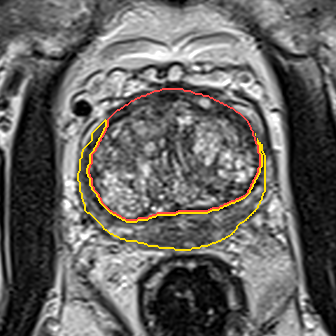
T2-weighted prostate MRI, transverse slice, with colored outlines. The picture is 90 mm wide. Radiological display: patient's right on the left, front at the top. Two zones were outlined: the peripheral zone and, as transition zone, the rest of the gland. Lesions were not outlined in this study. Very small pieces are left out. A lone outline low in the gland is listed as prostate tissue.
Yellow: the peripheral zone (PZ). The red line outlines the transition zone (TZ).
This slice is at the mid-gland. The gland measures 51 mm transverse by 44 mm anteroposterior on this slice. About 75% of the gland's area here is transition zone.